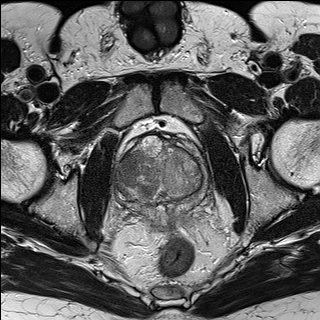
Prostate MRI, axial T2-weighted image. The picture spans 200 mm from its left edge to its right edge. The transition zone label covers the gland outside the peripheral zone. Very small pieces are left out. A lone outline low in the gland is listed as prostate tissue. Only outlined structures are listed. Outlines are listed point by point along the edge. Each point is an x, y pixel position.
Findings: Level: mid-gland. Peripheral zone (PZ): outline 168,140 179,140 190,143 197,149 203,158 207,172 207,185 203,198 189,212 167,218 141,215 124,207 120,204 115,196 113,186 114,182 121,193 126,198 146,205 175,201 192,194 197,189 201,178 200,169 197,163 189,153 171,145. Position of the transition zone (TZ): outline 152,134 194,157 202,179 193,194 154,206 131,202 121,194 113,182 121,164 141,139. The gland measures 59 mm transverse by 52 mm anteroposterior on this slice.